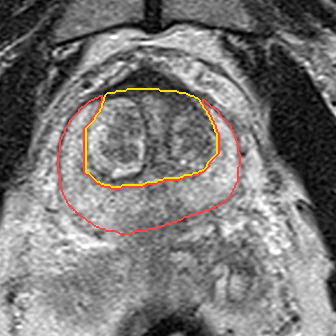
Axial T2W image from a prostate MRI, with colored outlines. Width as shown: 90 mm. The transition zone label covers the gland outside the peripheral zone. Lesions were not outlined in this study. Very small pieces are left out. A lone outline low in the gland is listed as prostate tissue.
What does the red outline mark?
The peripheral zone (PZ).
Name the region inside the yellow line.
The transition zone.